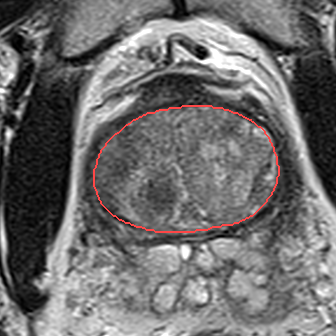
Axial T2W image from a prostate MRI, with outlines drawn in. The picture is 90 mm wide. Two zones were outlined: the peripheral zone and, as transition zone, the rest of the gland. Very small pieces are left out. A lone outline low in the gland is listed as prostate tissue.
Red: the transition zone (TZ).